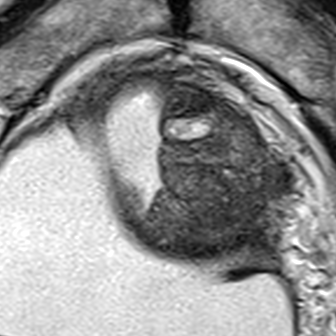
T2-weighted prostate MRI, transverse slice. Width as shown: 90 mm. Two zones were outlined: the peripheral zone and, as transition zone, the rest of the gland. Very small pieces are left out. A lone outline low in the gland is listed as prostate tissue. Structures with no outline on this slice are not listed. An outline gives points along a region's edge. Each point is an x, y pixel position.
This slice is at the base. Position of the transition zone (TZ): outline (187, 99) (229, 109) (263, 155) (255, 216) (196, 254) (162, 246) (152, 219) (164, 129).